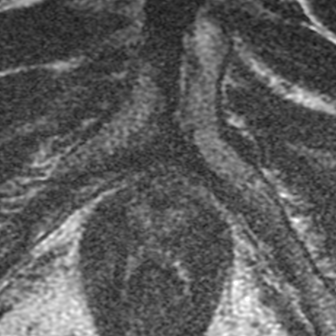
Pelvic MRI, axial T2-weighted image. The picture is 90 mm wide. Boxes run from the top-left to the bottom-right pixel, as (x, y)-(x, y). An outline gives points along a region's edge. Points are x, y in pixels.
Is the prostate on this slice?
The prostate is not on this slice. The slice is inferior to the prostate apex.